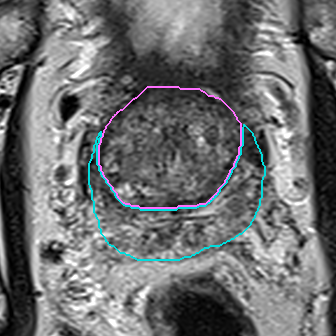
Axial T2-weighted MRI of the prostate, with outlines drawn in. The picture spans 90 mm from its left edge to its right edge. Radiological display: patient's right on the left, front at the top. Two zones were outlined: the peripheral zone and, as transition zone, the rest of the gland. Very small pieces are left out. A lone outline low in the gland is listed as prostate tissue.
Outlined in cyan: the peripheral zone (PZ). Outlined in magenta: the transition zone.
The slice passes through the prostate at the base. The transition zone makes up about 60% of the gland's cross-section.